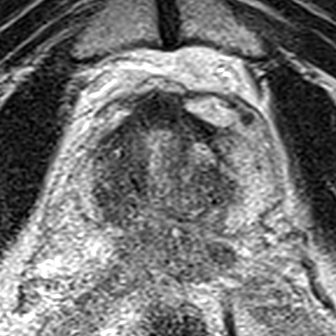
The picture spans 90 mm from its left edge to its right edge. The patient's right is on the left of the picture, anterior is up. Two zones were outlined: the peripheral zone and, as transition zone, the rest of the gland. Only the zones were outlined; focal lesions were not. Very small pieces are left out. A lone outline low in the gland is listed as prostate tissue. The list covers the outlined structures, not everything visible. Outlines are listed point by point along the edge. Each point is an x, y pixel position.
- Axial T2W image from a prostate MRI.
- This slice is at the mid-gland.
- Peripheral zone: right part outline 98,147 100,164 96,173 96,198 109,218 109,225 88,217 82,211 72,188 80,162; left part outline 216,128 251,140 274,174 269,206 239,233 174,215 184,205 220,203 234,196 225,163 214,150.
- Transition zone (TZ): outline 162,113 214,130 236,197 113,225 96,199 100,145.
- The transition zone makes up about 65% of the gland's cross-section.
- The peripheral zone has higher T2 signal than the transition zone.